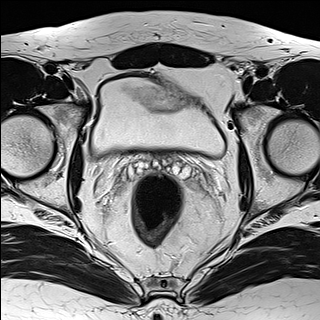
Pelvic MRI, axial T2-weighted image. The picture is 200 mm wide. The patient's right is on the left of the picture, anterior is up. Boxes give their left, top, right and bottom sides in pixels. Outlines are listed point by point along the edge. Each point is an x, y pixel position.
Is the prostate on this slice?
No. The slice lies above the base of the gland.